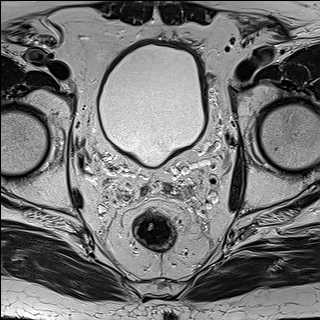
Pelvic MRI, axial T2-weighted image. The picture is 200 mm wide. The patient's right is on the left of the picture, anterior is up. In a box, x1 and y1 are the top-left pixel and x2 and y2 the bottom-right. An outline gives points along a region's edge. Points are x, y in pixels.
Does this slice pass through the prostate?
This slice does not pass through the prostate. The slice is superior to the prostate base.